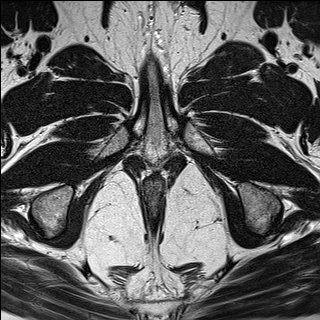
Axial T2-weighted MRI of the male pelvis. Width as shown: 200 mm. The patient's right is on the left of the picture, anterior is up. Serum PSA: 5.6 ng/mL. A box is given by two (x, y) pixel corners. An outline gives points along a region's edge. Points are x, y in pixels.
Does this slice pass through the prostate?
No. The slice lies below the apex of the gland.